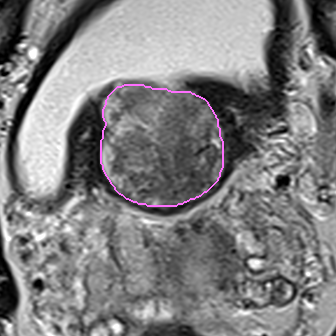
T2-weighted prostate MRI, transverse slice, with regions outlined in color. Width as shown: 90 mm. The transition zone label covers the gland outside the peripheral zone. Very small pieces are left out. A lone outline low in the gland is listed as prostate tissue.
- Outlined in magenta: the transition zone.